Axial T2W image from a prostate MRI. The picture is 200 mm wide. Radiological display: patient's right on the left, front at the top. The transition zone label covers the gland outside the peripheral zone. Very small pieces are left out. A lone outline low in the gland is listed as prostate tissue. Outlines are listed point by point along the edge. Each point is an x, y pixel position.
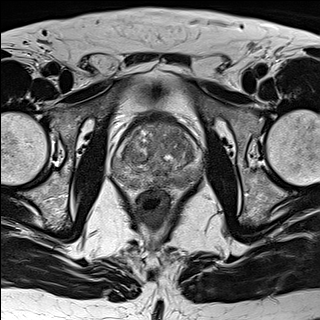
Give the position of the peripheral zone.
Outline (184, 131) (193, 137) (203, 153) (202, 168) (199, 174) (193, 180) (180, 184) (164, 183) (150, 187) (137, 188) (126, 184) (118, 176) (115, 169) (115, 157) (120, 145) (130, 133) (122, 151) (122, 160) (129, 169) (137, 173) (143, 173) (148, 169) (154, 168) (171, 170) (184, 169) (193, 158) (193, 147) (190, 141) (183, 134).
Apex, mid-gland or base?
Mid-gland.
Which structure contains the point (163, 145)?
The transition zone.